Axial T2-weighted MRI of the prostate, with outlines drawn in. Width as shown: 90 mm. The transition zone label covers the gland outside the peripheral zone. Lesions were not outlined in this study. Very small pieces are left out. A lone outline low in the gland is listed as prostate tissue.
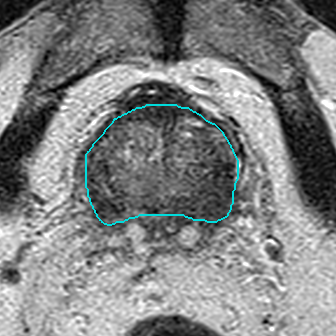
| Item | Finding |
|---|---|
| Cyan | transition zone (TZ) |